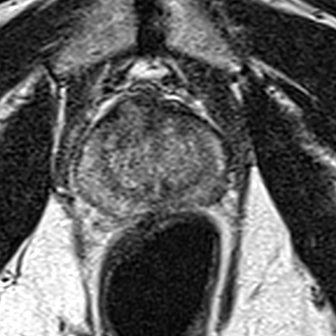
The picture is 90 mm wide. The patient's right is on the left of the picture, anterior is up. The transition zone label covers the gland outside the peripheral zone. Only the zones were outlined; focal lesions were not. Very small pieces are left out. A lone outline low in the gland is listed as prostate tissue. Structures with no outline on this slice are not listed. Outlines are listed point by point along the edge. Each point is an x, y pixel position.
Prostate MRI, axial T2-weighted image. This slice is at the mid-gland. Peripheral zone: outline (185, 112) (210, 123) (227, 148) (227, 184) (212, 202) (122, 216) (101, 211) (82, 197) (75, 185) (75, 161) (89, 135) (107, 119) (101, 163) (110, 181) (123, 190) (144, 195) (178, 195) (188, 190) (201, 179) (206, 156). The transition zone is at outline (131, 100) (185, 110) (208, 156) (190, 191) (143, 197) (106, 181) (104, 115). The gland measures 41 mm transverse by 31 mm anteroposterior on this slice.